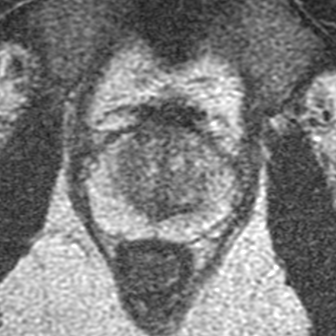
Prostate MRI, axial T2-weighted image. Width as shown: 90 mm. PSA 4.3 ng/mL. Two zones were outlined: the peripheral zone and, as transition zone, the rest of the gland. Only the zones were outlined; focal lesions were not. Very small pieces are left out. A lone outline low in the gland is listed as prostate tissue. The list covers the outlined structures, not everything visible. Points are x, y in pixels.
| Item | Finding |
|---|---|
| Peripheral zone (PZ) | (112, 210) |
| Transition zone (TZ) | (162, 169) |
| Gland size | 42 x 32 mm (transverse x anteroposterior) |
| Peripheral zone signal | hyperintense to the transition zone |